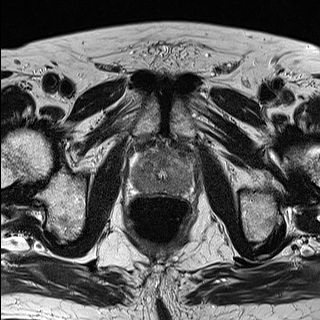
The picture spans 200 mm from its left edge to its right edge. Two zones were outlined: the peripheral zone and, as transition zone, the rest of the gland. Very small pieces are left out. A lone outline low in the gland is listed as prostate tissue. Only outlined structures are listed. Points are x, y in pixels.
Axial T2-weighted MRI of the prostate. The slice passes through the prostate at the apex. Position of the peripheral zone: (179, 180). The transition zone is at (159, 164). The gland measures 38 mm transverse by 28 mm anteroposterior on this slice.